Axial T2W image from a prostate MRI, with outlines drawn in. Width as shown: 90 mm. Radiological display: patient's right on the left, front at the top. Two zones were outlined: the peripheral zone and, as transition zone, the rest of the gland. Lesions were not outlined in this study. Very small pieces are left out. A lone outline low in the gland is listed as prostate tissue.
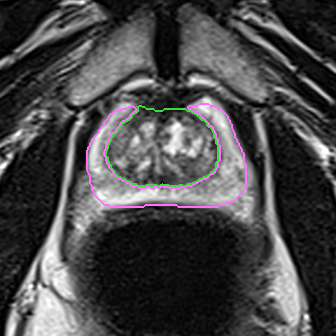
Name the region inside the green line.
The transition zone.
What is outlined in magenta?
The peripheral zone.
This slice is at the mid-gland. The gland measures 43 mm transverse by 28 mm anteroposterior on this slice. The peripheral zone has higher T2 signal than the transition zone.